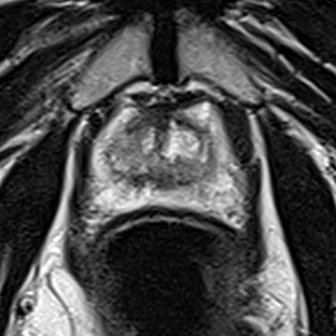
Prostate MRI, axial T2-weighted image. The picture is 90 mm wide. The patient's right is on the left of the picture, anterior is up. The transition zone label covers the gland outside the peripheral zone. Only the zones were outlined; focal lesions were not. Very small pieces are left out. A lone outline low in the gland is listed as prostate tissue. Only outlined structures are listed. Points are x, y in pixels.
Findings: Position of the peripheral zone: (215, 187). Transition zone (TZ): (167, 148). The gland measures 39 mm transverse by 28 mm anteroposterior on this slice. The transition zone makes up about 50% of the gland's cross-section. The peripheral zone is hyperintense to the transition zone.